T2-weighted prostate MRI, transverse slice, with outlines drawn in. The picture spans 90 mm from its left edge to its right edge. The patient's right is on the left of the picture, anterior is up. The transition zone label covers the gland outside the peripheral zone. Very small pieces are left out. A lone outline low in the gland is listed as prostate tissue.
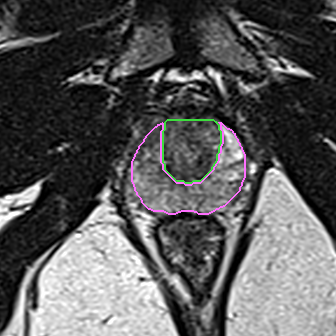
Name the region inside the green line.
The transition zone (TZ).
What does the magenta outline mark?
The peripheral zone (PZ).
The peripheral zone has higher T2 signal than the transition zone.